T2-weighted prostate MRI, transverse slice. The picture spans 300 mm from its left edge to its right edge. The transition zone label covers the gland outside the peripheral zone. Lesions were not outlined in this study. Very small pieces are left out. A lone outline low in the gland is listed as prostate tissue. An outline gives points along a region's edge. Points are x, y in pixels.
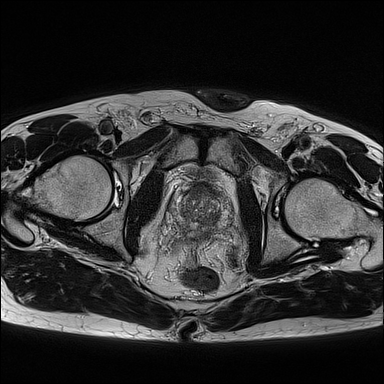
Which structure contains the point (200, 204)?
The transition zone.
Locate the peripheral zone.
Outline (189, 188) (182, 198) (180, 203) (181, 213) (185, 218) (201, 226) (212, 226) (214, 225) (217, 222) (220, 216) (220, 204) (218, 200) (219, 195) (225, 200) (228, 207) (228, 218) (226, 222) (222, 226) (208, 231) (200, 231) (194, 228) (189, 228) (180, 224) (174, 214) (173, 204) (176, 196) (183, 190).
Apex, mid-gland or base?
Mid-gland.